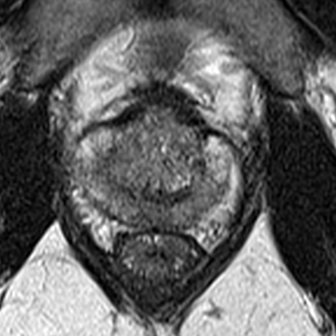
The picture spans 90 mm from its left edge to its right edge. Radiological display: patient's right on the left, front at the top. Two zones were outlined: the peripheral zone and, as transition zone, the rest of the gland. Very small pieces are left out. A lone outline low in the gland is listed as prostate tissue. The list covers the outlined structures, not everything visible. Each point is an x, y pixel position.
T2-weighted prostate MRI, transverse slice. This slice is at the mid-gland. The peripheral zone (PZ) is at (96, 166). Position of the transition zone: (158, 159). The transition zone makes up about 50% of the gland's cross-section.